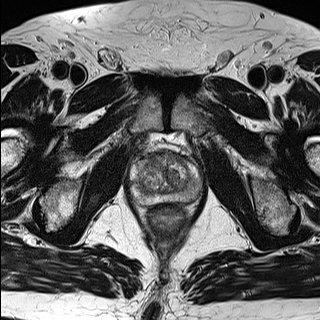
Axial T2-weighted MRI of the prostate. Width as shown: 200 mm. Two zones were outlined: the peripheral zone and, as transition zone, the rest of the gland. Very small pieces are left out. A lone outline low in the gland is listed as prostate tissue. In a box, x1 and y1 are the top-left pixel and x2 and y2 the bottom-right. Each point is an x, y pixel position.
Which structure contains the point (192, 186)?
The peripheral zone.
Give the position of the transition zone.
Box x1=141 y1=153 x2=188 y2=195.